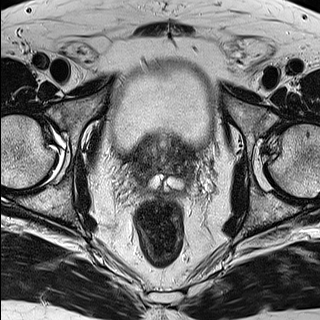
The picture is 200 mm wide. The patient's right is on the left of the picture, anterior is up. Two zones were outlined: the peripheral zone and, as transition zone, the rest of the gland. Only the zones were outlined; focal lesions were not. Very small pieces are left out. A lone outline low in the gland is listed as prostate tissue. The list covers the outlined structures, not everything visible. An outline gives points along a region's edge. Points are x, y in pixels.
- Axial T2-weighted MRI of the prostate.
- This slice is at the base.
- The transition zone is at outline 155,132 176,134 187,144 194,161 190,175 163,174 148,182 137,178 133,168 135,153 145,137.